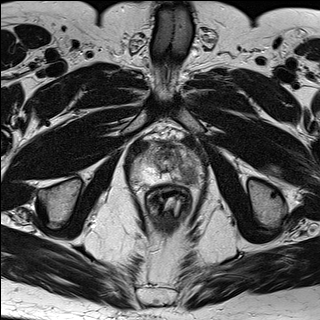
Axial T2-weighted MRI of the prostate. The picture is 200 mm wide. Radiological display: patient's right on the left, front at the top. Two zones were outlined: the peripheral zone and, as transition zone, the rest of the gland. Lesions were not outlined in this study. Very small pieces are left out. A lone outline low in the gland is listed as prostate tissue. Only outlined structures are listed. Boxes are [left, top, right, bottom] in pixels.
The slice passes through the prostate at the apex. Position of the peripheral zone: box [132, 141, 203, 185]. Position of the transition zone (TZ): box [155, 142, 180, 170]. The gland measures 44 mm transverse by 28 mm anteroposterior on this slice. The peripheral zone is hyperintense to the transition zone.